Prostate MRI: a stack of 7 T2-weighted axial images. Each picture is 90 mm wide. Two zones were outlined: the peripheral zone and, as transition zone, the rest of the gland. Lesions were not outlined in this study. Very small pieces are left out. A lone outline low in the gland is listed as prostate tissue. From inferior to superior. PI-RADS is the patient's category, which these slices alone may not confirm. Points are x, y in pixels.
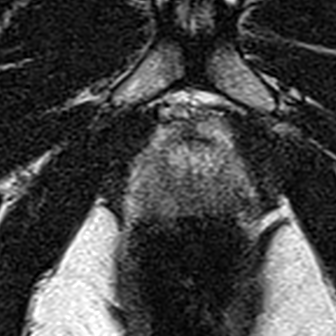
Picture 1, apex. The transition zone (TZ) is at (184, 166).
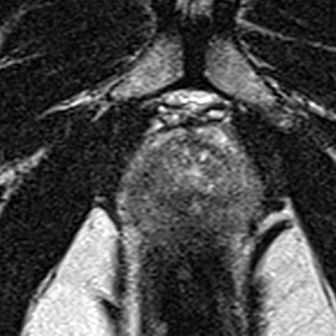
Picture 2, apex. Transition zone (TZ): (187, 177).
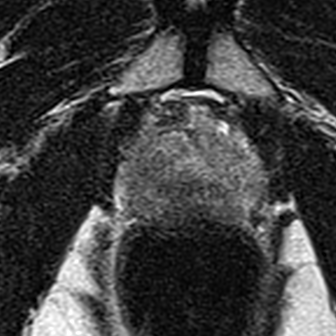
Picture 3, mid-gland. Transition zone (TZ): (181, 156).
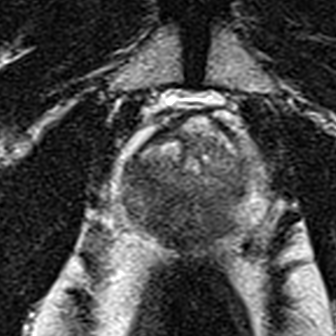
Picture 4, mid-gland. The transition zone (TZ) is at (196, 160).
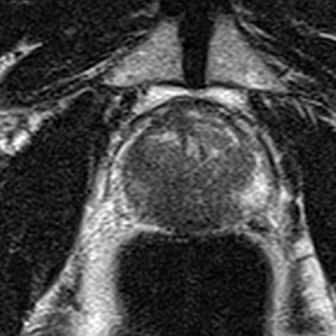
Picture 5, mid-gland. Transition zone (TZ): (195, 147).
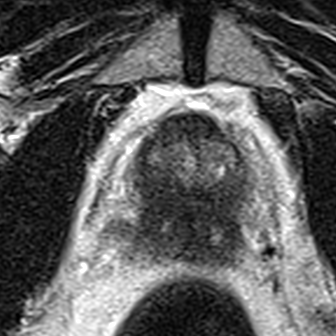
Picture 6. The transition zone (TZ) is at (189, 166).
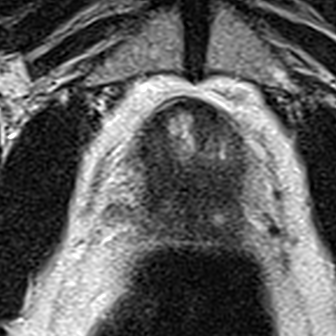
Picture 7. The transition zone (TZ) is at (187, 153).
Summary: At its widest (picture 6) the gland measures 47 mm transverse by 42 mm anteroposterior. About 45% of the outlined gland is transition zone. PI-RADS 5: clinically significant cancer highly likely.